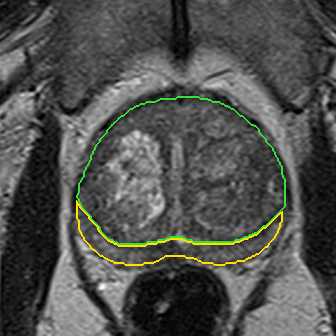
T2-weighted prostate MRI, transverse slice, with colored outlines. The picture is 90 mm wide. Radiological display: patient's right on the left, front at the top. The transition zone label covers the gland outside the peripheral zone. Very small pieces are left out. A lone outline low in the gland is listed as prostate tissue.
Yellow: the peripheral zone. Green: the transition zone (TZ).